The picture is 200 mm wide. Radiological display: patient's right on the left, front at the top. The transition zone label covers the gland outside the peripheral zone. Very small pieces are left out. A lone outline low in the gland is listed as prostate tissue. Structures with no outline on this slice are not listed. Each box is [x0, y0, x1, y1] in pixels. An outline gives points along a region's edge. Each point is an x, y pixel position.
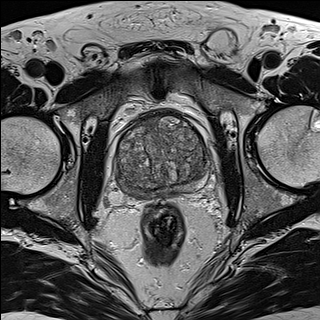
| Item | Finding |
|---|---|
| Study | T2-weighted prostate MRI, transverse slice |
| Level | mid-gland |
| Peripheral zone (PZ) | outline 209,164 208,177 200,188 154,199 141,199 126,193 118,184 115,175 115,170 120,171 132,183 142,189 151,191 163,186 174,186 189,181 200,175 |
| Transition zone (TZ) | box [114, 112, 209, 191] |
| Gland size | 59 x 54 mm (transverse x anteroposterior) |